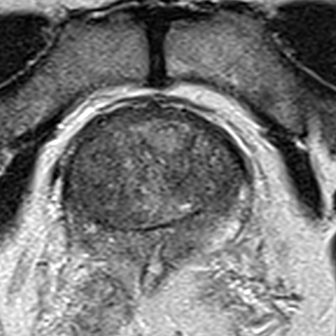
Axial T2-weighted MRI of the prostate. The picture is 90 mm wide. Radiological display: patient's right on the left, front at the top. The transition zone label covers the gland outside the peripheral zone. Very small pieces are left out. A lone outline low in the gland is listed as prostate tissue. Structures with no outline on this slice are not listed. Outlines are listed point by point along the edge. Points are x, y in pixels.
Findings: This slice is at the mid-gland. Position of the peripheral zone (PZ): outline (241, 171) (249, 194) (242, 221) (218, 245) (195, 252) (99, 252) (79, 239) (67, 212) (68, 176) (84, 206) (97, 219) (118, 228) (159, 226) (218, 205). The transition zone is at outline (150, 111) (207, 125) (234, 152) (239, 178) (207, 213) (151, 229) (110, 227) (83, 208) (71, 162) (103, 125). The gland measures 49 mm transverse by 38 mm anteroposterior on this slice.